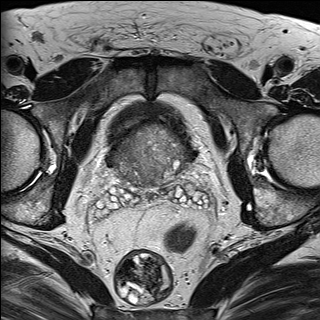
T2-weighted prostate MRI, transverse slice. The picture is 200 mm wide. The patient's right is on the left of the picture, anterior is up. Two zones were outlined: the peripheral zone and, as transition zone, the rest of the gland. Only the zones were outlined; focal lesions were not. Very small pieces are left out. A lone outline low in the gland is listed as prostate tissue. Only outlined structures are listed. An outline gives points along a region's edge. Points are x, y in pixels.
{"transition zone (TZ)": "outline 143,120 170,127 183,140 188,153 184,170 171,182 155,188 131,184 116,162 121,137"}